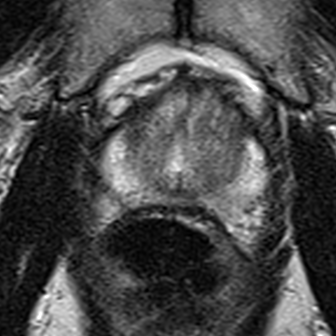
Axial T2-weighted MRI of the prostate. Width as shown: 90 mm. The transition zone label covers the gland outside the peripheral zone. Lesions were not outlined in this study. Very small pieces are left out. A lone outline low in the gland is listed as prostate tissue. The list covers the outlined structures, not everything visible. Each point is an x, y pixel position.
Findings: The peripheral zone is at (124, 182). Transition zone: (190, 140). On this slice the prostate is 44 mm wide and 33 mm front to back. About 65% of the gland's area here is transition zone. The peripheral zone is hyperintense to the transition zone.